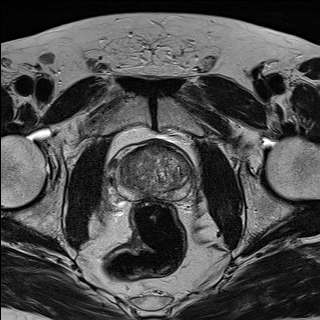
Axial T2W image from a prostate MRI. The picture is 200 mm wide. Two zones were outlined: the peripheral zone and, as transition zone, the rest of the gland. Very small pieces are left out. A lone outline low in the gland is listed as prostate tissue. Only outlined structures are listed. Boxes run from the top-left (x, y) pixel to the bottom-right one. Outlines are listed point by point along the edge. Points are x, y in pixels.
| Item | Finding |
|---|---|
| Level | mid-gland |
| Peripheral zone (PZ) | outline 127,155 127,159 121,170 121,176 129,186 140,190 157,193 164,193 175,190 186,180 190,168 193,174 193,184 187,197 174,202 157,198 150,198 134,202 124,199 116,188 116,171 118,165 |
| Transition zone | box (121, 146) to (191, 193) |
| Gland size | 48 x 35 mm (transverse x anteroposterior) |